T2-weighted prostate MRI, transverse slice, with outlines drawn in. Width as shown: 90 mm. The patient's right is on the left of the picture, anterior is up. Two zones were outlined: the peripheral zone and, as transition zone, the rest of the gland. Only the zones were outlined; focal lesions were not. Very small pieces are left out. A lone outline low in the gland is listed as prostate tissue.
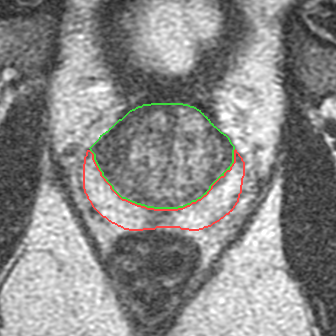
- The red line outlines the peripheral zone (PZ).
- Outlined in green: the transition zone (TZ).
The gland measures 43 mm transverse by 34 mm anteroposterior on this slice. About 70% of the gland's area here is transition zone. The peripheral zone is hyperintense to the transition zone.